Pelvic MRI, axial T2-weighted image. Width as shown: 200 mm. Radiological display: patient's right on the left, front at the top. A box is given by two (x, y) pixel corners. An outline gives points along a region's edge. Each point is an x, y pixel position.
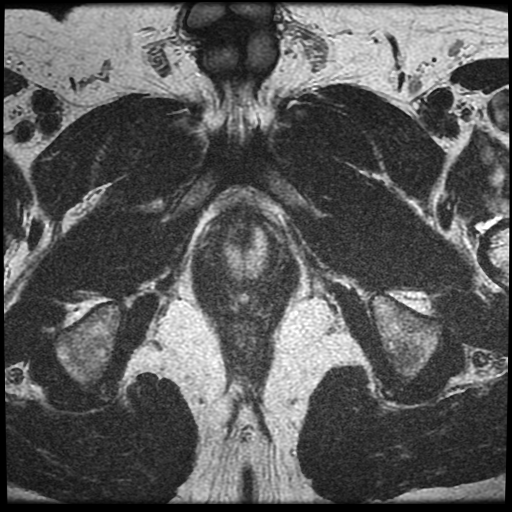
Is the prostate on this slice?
No. The slice is inferior to the prostate apex.